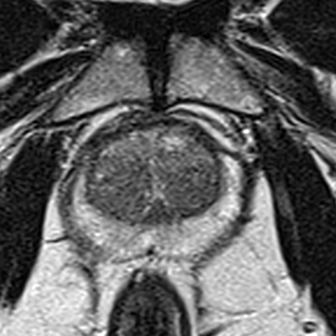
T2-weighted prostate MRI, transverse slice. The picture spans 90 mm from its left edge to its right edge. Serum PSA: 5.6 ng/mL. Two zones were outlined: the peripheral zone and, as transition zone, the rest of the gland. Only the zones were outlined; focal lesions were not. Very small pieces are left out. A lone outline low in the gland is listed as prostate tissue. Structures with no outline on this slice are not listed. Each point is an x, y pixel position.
Level: mid-gland. The peripheral zone is at (119, 241). Transition zone (TZ): (160, 175). On this slice the prostate is 47 mm wide and 36 mm front to back. About 60% of the gland's area here is transition zone. The peripheral zone is hyperintense to the transition zone.